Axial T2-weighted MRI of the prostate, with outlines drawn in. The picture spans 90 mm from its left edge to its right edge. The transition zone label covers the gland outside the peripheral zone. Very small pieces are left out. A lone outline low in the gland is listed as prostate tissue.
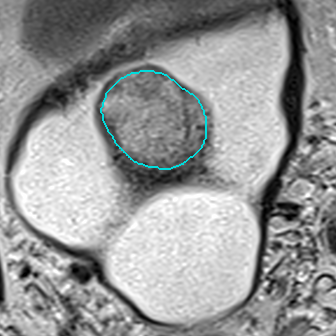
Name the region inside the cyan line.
The transition zone (TZ).
Level: base.